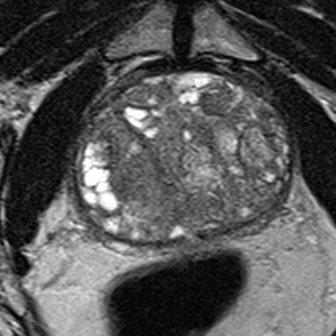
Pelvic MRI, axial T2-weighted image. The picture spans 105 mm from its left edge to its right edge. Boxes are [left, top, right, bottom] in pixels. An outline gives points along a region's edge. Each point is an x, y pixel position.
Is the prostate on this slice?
Yes.
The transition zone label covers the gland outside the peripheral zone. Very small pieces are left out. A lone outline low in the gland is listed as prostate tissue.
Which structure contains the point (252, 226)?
The peripheral zone.
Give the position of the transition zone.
Box [73, 68, 291, 242].